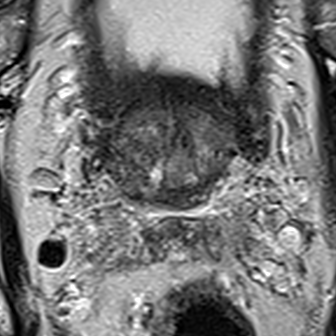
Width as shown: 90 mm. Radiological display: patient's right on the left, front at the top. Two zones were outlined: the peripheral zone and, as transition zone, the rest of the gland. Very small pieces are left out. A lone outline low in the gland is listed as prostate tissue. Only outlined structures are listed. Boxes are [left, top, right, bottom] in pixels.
- Axial T2W image from a prostate MRI.
- This slice is at the base.
- The transition zone (TZ) is at box [109, 95, 238, 205].